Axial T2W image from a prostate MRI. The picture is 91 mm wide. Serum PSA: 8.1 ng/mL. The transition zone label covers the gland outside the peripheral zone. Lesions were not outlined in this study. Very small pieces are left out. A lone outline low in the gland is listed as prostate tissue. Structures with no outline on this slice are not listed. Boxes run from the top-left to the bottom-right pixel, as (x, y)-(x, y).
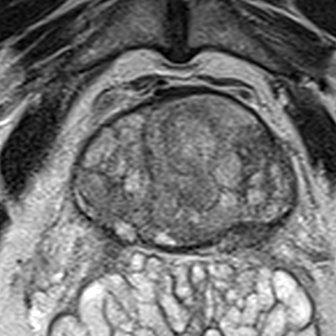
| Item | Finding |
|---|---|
| Transition zone (TZ) | box (77, 94)-(293, 251) |